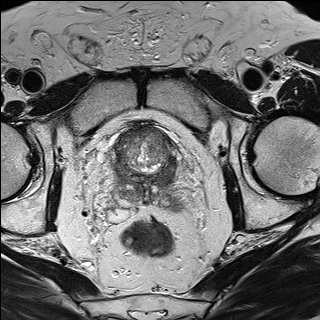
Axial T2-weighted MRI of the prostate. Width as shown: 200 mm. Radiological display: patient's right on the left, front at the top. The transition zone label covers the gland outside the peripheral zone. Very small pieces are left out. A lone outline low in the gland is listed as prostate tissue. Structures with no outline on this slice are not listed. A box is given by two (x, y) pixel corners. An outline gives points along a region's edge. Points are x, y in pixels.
The slice passes through the prostate at the mid-gland. Position of the peripheral zone (PZ): outline (124, 135) (121, 140) (120, 148) (126, 163) (133, 170) (145, 175) (155, 174) (166, 164) (170, 155) (170, 147) (168, 142) (172, 146) (175, 157) (175, 167) (172, 176) (166, 182) (159, 184) (134, 183) (124, 177) (117, 170) (114, 160) (116, 143). Transition zone (TZ): box (120, 127)-(170, 175). The gland measures 38 mm transverse by 36 mm anteroposterior on this slice.